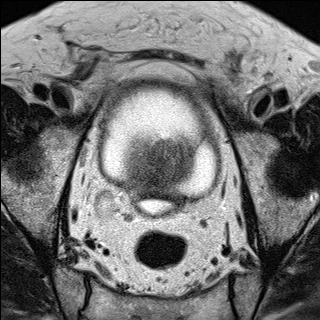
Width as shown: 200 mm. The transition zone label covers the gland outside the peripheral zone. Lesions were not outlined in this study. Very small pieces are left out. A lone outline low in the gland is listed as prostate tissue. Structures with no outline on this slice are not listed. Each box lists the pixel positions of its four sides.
{"study": "Axial T2-weighted MRI of the prostate", "level": "base", "transition zone": "box left=148, top=148, right=182, bottom=178"}